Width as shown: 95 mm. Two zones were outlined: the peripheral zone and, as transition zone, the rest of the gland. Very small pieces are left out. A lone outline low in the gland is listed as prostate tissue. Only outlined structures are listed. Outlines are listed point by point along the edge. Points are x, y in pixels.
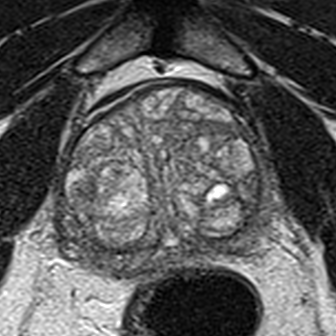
{"study": "T2-weighted prostate MRI, transverse slice", "level": "mid-gland", "peripheral zone (PZ)": "outline 259,156 273,175 273,210 267,227 246,248 230,255 188,259 164,268 147,268 120,277 85,270 63,259 54,228 61,187 74,227 97,248 112,253 133,253 164,237 198,246 216,244 236,233 253,216 260,202 262,167", "transition zone (TZ)": "outline 153,84 200,87 239,113 264,166 261,203 217,246 165,239 111,255 71,225 61,195 66,154 96,112"}